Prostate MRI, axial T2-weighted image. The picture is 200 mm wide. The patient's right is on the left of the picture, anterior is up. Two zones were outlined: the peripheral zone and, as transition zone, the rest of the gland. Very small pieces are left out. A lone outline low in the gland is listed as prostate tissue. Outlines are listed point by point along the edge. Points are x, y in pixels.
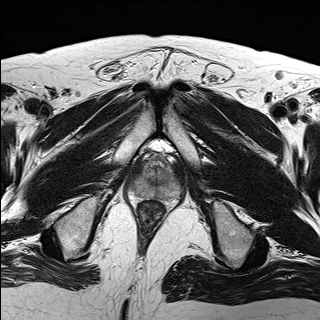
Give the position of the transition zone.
Outline 154,165 163,166 168,172 167,181 161,186 152,185 147,179 148,170.
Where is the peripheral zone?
Outline 150,162 162,162 171,166 180,183 180,191 175,198 161,200 153,197 138,197 134,194 135,181, leaving out outline 154,165 163,166 168,172 167,181 161,186 152,185 147,179 148,170.